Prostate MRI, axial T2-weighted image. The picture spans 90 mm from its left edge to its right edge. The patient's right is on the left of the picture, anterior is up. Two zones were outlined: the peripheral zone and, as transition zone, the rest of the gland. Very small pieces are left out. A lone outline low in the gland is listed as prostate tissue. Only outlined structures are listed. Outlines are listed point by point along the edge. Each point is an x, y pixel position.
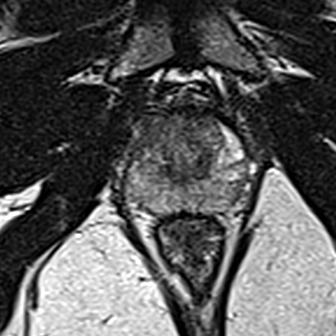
Position of the peripheral zone (PZ): outline 163,122 164,169 186,184 200,182 217,162 222,143 218,122 236,133 246,154 246,178 225,207 209,215 168,215 141,203 131,182 131,161 145,136. Transition zone (TZ): outline 166,118 214,118 221,125 219,161 201,183 176,183 163,170. The peripheral zone is hyperintense to the transition zone.